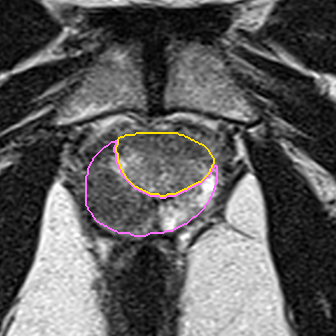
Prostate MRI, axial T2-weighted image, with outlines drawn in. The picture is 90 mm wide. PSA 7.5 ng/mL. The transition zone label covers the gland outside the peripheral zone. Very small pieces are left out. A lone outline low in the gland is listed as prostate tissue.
Outlines: Magenta: the peripheral zone. The yellow line outlines the transition zone (TZ).
Level: apex. The gland measures 36 mm transverse by 28 mm anteroposterior on this slice. The transition zone makes up about 45% of the gland's cross-section.